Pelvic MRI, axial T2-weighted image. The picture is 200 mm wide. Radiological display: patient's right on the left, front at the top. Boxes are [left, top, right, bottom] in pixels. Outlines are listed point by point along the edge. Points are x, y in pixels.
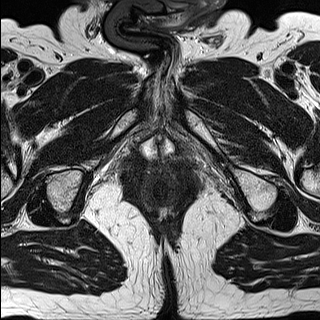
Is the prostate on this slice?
No. The slice lies below the apex of the gland.